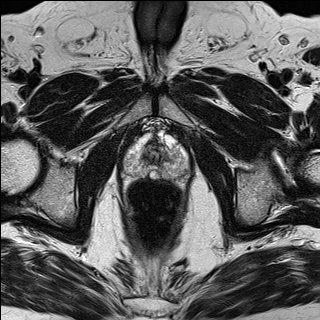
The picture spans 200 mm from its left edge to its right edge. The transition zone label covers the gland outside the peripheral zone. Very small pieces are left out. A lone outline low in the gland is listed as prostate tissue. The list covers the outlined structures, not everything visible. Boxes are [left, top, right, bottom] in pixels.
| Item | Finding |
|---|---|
| Study | T2-weighted prostate MRI, transverse slice |
| Level | apex |
| Peripheral zone (PZ) | box [123, 131, 190, 179] |
| Transition zone (TZ) | box [142, 135, 167, 166] |
| Gland size | 42 x 30 mm (transverse x anteroposterior) |
| Transition zone share | about 20% of the gland's area |
| Peripheral zone signal | hyperintense to the transition zone |